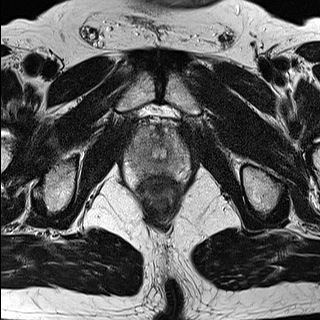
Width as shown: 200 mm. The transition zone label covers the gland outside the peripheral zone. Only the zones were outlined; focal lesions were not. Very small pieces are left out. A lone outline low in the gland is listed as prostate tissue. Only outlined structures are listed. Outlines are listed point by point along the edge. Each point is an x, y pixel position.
Axial T2-weighted MRI of the prostate. This slice is at the apex. Peripheral zone (PZ): outline 145,128 148,128 148,135 144,143 145,151 159,163 167,162 173,154 173,148 170,142 172,131 180,136 181,157 179,165 175,170 170,172 144,173 133,167 129,158 130,147 137,133. Position of the transition zone (TZ): outline 150,128 172,131 170,141 173,155 168,162 158,163 146,154 144,142. About 40% of the gland's area here is transition zone.